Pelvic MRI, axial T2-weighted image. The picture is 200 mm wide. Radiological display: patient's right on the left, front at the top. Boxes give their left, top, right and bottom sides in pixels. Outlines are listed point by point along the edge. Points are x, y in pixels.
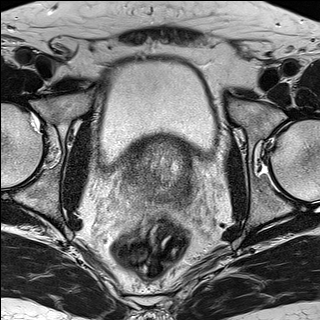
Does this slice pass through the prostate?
Yes.
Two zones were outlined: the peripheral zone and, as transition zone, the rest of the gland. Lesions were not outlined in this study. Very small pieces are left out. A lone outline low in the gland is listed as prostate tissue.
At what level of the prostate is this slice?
Base.
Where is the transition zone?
Outline (155, 142) (174, 145) (185, 161) (182, 192) (171, 201) (145, 198) (134, 182) (139, 158).